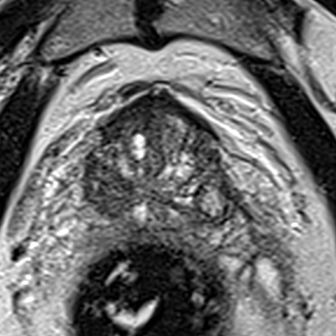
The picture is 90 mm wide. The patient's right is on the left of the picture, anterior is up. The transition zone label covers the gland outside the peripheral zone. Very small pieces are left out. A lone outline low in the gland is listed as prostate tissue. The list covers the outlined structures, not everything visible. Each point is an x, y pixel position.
Axial T2-weighted MRI of the prostate. Level: base. Position of the peripheral zone: (111, 195). Position of the transition zone (TZ): (160, 151). On this slice the prostate is 37 mm wide and 28 mm front to back. About 70% of the gland's area here is transition zone.